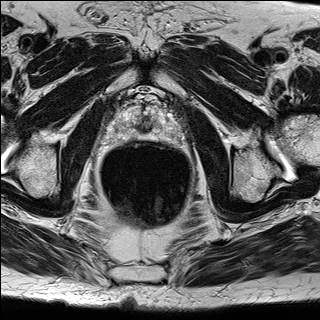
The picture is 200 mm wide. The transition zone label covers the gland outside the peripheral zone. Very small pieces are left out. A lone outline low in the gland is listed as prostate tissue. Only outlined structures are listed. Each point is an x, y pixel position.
- Axial T2-weighted MRI of the prostate.
- Level: apex.
- The peripheral zone (PZ) is at (165, 130).
- Position of the transition zone (TZ): (143, 122).
- The peripheral zone is hyperintense to the transition zone.